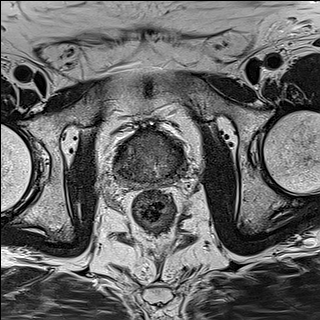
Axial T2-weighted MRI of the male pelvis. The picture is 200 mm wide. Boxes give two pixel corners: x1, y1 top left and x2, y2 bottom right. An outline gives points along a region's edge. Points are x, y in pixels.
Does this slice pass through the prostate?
Yes.
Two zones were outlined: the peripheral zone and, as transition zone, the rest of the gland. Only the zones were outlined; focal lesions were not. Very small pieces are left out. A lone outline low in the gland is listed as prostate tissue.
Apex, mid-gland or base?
Mid-gland.
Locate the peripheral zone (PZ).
Outline 183,158 190,164 185,175 164,186 149,189 134,189 121,184 115,179 112,169 118,163 118,168 125,177 140,183 156,183 170,178 177,173 182,166.
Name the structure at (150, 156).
The transition zone (TZ).